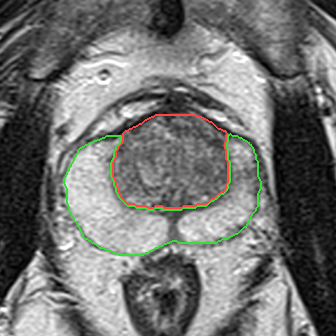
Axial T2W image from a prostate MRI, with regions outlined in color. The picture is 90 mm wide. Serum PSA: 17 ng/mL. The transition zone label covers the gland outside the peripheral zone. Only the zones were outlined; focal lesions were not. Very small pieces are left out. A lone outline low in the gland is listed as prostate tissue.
{"green": "peripheral zone (PZ)", "red": "transition zone (TZ)"}